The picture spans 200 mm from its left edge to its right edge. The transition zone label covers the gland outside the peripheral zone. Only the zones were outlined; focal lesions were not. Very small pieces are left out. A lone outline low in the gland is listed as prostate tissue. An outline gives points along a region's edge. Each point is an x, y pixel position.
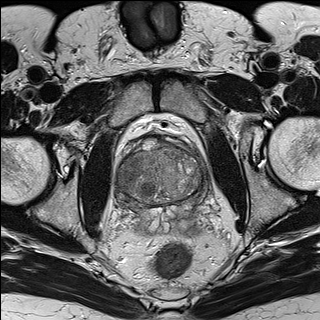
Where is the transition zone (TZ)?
Outline (147, 139) (182, 147) (197, 158) (203, 181) (190, 199) (148, 207) (130, 201) (120, 192) (117, 175) (122, 165).
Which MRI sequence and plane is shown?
Prostate MRI, axial T2-weighted image.